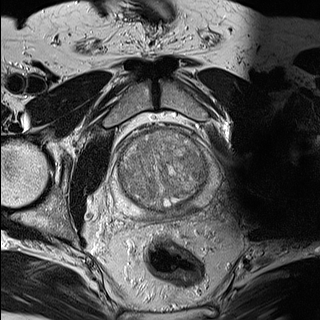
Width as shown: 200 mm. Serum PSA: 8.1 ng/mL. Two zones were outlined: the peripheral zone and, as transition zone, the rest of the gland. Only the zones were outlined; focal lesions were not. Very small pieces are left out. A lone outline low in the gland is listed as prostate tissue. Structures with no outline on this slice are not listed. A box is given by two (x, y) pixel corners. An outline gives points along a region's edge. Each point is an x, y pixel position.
Axial T2W image from a prostate MRI. The slice passes through the prostate at the mid-gland. Peripheral zone: outline (193, 139) (213, 157) (221, 176) (220, 185) (204, 206) (179, 216) (142, 220) (125, 215) (114, 205) (110, 178) (119, 159) (119, 180) (123, 190) (135, 202) (145, 208) (151, 210) (167, 210) (179, 206) (194, 195) (205, 181) (207, 166) (200, 149). Transition zone (TZ): box (118, 129)-(207, 210). The gland measures 69 mm transverse by 57 mm anteroposterior on this slice. About 75% of the gland's area here is transition zone.